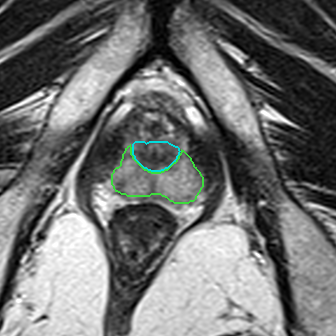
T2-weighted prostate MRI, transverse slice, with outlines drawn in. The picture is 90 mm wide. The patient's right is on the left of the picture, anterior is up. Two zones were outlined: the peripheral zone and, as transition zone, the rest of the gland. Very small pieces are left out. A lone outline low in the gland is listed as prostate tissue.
Outlines: The green line outlines the peripheral zone (PZ). Outlined in cyan: the transition zone (TZ).
The slice passes through the prostate at the apex. The peripheral zone has higher T2 signal than the transition zone.